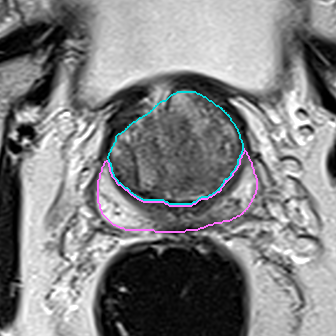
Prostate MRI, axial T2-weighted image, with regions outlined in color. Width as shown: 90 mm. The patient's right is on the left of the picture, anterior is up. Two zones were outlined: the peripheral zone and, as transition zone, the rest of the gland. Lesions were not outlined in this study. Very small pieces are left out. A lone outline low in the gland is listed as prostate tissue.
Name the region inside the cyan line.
The transition zone.
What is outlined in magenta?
The peripheral zone.
The slice passes through the prostate at the base. The gland measures 43 mm transverse by 38 mm anteroposterior on this slice. About 65% of the gland's area here is transition zone.